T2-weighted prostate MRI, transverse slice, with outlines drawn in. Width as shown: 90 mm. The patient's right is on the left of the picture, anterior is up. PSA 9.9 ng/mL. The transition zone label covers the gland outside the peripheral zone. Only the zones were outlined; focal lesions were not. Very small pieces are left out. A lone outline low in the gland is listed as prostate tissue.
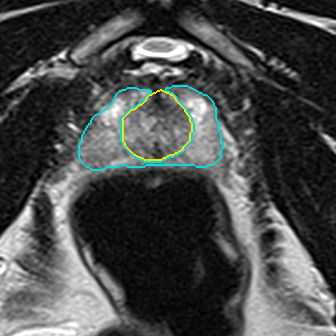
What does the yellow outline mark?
The transition zone.
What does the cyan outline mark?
The peripheral zone.
Level: apex. The transition zone makes up about 40% of the gland's cross-section.